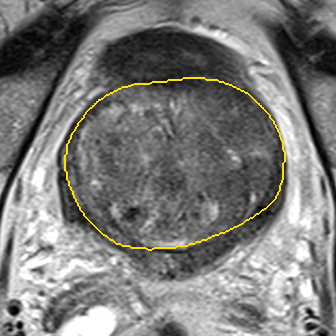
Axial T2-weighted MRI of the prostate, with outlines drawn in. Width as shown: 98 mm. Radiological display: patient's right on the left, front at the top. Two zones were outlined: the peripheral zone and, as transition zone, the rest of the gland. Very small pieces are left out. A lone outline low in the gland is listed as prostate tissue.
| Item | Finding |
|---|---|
| Yellow | transition zone (TZ) |